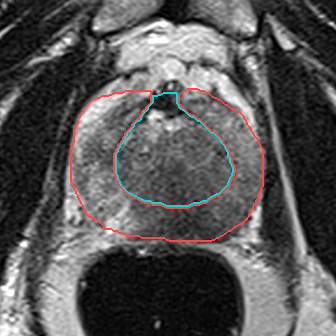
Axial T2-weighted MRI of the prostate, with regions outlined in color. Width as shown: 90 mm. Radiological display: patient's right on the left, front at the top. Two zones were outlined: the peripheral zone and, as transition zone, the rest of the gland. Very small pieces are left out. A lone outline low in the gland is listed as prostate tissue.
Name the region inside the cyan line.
The transition zone (TZ).
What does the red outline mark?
The peripheral zone (PZ).